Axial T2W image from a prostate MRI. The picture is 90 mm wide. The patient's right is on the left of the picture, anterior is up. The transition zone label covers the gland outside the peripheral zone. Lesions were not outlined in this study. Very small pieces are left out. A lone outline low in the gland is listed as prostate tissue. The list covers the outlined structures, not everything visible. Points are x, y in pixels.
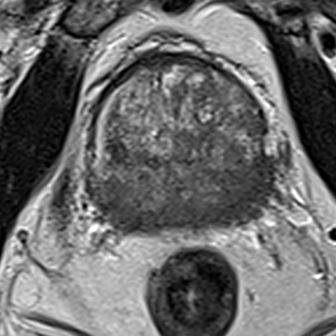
Peripheral zone: (139, 196). The transition zone (TZ) is at (168, 110). On this slice the prostate is 48 mm wide and 46 mm front to back.